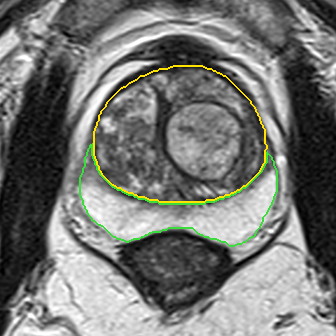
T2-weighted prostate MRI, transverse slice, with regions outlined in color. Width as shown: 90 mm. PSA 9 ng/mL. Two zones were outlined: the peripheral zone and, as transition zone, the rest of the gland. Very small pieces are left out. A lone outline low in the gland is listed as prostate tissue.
Outlined in green: the peripheral zone. Outlined in yellow: the transition zone.
This slice is at the mid-gland. The gland measures 53 mm transverse by 49 mm anteroposterior on this slice. About 70% of the gland's area here is transition zone. The peripheral zone has higher T2 signal than the transition zone.